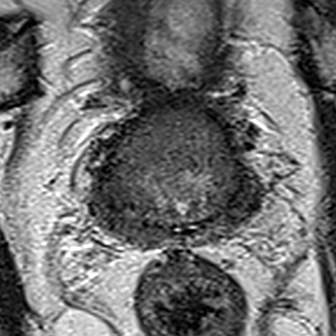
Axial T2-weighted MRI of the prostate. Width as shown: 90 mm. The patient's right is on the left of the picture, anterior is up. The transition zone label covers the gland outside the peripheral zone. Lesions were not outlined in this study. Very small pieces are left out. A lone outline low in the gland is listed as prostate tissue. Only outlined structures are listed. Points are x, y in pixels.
Findings: The slice passes through the prostate at the mid-gland. The peripheral zone is at (123, 219). The transition zone (TZ) is at (176, 164). On this slice the prostate is 41 mm wide and 37 mm front to back.